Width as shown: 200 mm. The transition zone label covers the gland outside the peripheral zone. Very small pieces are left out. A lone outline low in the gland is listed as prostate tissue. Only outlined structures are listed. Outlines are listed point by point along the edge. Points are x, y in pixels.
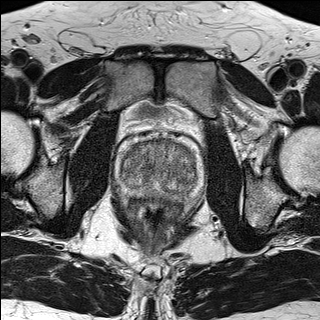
- Axial T2-weighted MRI of the prostate.
- Position of the peripheral zone: outline (138, 143) (144, 144) (137, 147) (129, 155) (121, 172) (122, 180) (128, 187) (133, 189) (161, 189) (172, 193) (177, 193) (186, 190) (191, 185) (195, 172) (194, 159) (186, 149) (194, 149) (198, 151) (204, 159) (204, 178) (197, 195) (187, 201) (171, 201) (162, 198) (133, 200) (124, 197) (116, 186) (114, 180) (114, 168) (117, 160) (129, 148).
- The transition zone (TZ) is at outline (149, 142) (176, 143) (193, 156) (195, 173) (187, 190) (171, 193) (152, 188) (132, 189) (123, 183) (121, 171) (126, 158) (136, 147).
- The gland measures 56 mm transverse by 37 mm anteroposterior on this slice.